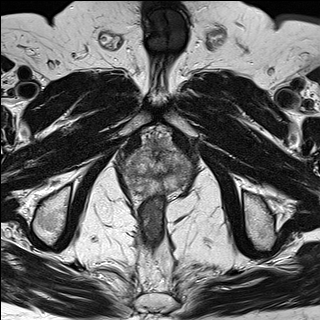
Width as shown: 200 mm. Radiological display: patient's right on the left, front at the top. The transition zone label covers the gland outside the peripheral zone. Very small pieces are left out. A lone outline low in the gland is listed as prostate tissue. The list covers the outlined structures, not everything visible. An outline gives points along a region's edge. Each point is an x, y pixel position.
{"study": "Axial T2W image from a prostate MRI", "level": "apex", "peripheral zone": "outline 188,162 189,174 185,184 180,189 161,196 139,192 130,184 126,175 126,163 133,170 149,179 161,180 172,175", "transition zone": "outline 151,141 176,145 187,163 162,181 140,176 126,165 126,159 133,149"}